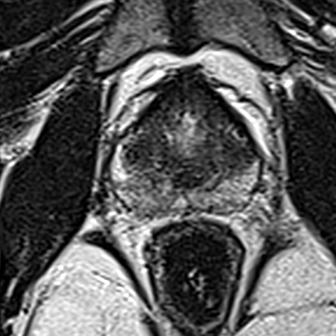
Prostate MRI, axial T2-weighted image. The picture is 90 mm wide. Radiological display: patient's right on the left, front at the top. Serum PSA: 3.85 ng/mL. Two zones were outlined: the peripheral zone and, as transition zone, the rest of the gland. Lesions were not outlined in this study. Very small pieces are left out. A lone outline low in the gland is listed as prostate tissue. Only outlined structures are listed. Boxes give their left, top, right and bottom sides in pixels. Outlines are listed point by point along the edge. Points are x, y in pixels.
Peripheral zone (PZ): outline (124, 141) (127, 167) (149, 184) (166, 189) (213, 187) (242, 170) (257, 155) (255, 186) (241, 205) (224, 212) (191, 208) (167, 215) (152, 215) (137, 210) (120, 196) (110, 175) (113, 154). Position of the transition zone: box left=124, top=98, right=255, bottom=189. The peripheral zone is hyperintense to the transition zone.